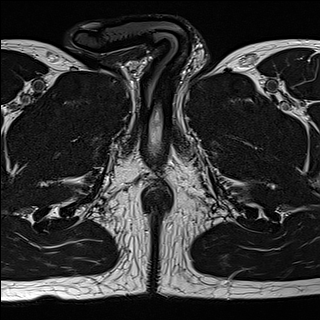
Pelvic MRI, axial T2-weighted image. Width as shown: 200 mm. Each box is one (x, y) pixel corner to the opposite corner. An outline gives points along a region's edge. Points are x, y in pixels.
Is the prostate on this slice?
The prostate is not on this slice. The slice is inferior to the prostate apex.